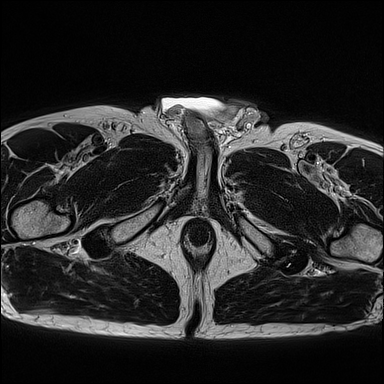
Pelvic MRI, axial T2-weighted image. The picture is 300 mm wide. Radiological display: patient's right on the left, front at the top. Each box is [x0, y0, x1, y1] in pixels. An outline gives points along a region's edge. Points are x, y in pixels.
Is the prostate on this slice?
No. The slice lies below the apex of the gland.